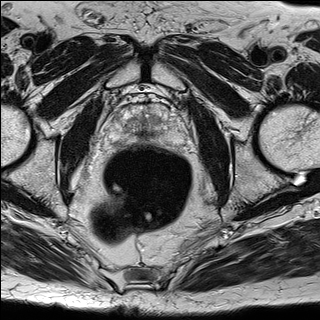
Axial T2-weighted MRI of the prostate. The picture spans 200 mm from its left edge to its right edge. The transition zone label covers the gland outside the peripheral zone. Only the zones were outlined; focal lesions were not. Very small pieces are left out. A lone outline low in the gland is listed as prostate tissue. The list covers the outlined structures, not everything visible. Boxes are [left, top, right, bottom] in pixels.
- This slice is at the mid-gland.
- Peripheral zone (PZ): box [107, 102, 187, 146].
- The transition zone (TZ) is at box [126, 114, 166, 136].
- The gland measures 50 mm transverse by 28 mm anteroposterior on this slice.
- The transition zone makes up about 25% of the gland's cross-section.
- The peripheral zone has higher T2 signal than the transition zone.